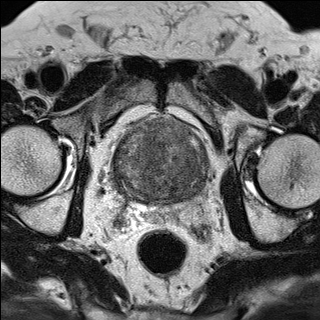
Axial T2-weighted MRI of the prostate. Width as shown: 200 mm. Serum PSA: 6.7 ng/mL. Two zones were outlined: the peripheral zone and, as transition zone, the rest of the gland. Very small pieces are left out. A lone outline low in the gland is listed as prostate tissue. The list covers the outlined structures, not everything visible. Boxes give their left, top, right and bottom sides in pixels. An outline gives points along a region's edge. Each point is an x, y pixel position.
Position of the peripheral zone (PZ): outline (206, 177) (204, 184) (195, 193) (183, 199) (167, 203) (148, 203) (135, 199) (125, 193) (119, 187) (115, 178) (151, 197) (172, 197) (187, 192). The transition zone (TZ) is at box left=113, top=115, right=207, bottom=197.